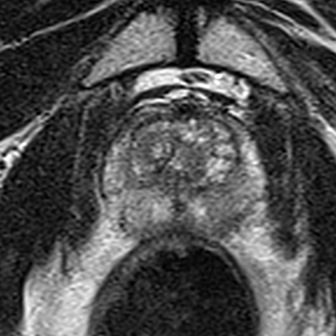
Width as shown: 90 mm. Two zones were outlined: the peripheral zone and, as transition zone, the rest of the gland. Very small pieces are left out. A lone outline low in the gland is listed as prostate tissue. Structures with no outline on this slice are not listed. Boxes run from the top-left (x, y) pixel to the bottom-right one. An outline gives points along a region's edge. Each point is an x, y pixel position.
{"study": "Axial T2-weighted MRI of the prostate", "peripheral zone": "outline 230,118 246,127 260,162 258,194 246,211 220,227 199,232 149,232 118,213 106,189 106,163 118,139 125,144 127,174 133,187 157,197 198,197 223,183 239,165 237,136", "transition zone (TZ)": "box (123, 108) to (239, 197)", "transition zone share": "about 55% of the gland's area"}